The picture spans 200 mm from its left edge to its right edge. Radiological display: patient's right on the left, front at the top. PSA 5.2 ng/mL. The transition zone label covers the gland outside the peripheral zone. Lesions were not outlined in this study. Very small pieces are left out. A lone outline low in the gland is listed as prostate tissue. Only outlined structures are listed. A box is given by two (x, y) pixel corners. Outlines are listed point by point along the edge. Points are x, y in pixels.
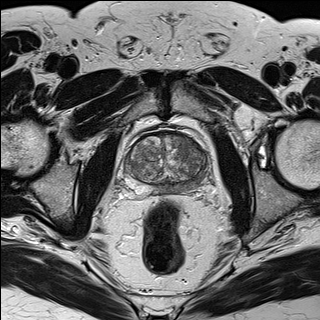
{"study": "Prostate MRI, axial T2-weighted image", "level": "mid-gland", "peripheral zone (PZ)": "outline (130, 151) (130, 173) (137, 178) (151, 183) (160, 184) (188, 180) (199, 171) (207, 156) (208, 170) (205, 178) (195, 190) (185, 193) (144, 195) (129, 188) (125, 183) (125, 161)", "transition zone (TZ)": "box (129, 131)-(206, 184)", "gland size": "52 x 40 mm (transverse x anteroposterior)", "transition zone share": "about 75% of the gland's area"}